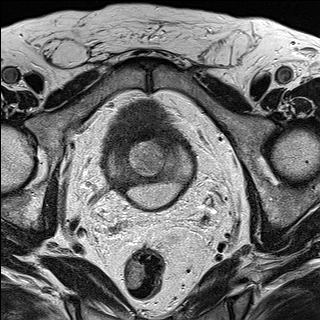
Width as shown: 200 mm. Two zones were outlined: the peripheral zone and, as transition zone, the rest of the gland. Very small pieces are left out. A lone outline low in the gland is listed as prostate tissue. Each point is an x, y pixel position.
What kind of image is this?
T2-weighted prostate MRI, transverse slice.
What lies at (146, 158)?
The transition zone.
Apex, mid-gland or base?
Base.